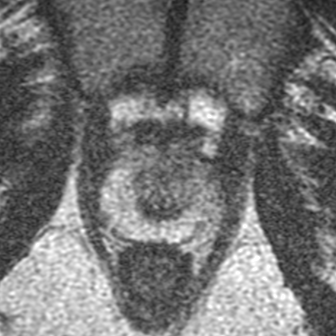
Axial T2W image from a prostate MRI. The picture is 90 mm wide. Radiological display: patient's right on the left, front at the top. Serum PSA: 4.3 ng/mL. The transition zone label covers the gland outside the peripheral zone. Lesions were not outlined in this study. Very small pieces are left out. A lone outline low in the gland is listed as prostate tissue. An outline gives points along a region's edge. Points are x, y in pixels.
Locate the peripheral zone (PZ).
Outline 141,147 154,148 157,158 137,180 134,202 151,217 168,217 185,202 191,192 189,169 194,164 205,163 217,173 220,202 190,240 139,243 119,236 106,222 100,209 105,174 116,160.
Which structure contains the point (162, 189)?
The transition zone.
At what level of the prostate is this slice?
Apex.